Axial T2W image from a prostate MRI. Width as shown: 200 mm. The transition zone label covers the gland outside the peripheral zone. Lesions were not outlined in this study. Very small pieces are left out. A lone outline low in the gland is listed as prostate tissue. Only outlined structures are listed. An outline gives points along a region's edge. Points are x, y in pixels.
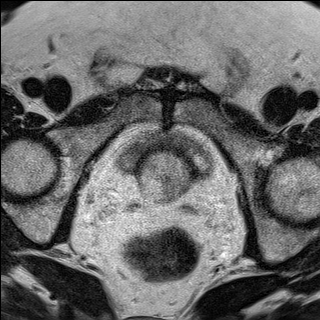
Level: base. Position of the transition zone: outline (158, 148) (174, 149) (191, 164) (190, 185) (172, 203) (151, 203) (140, 194) (138, 163) (144, 155).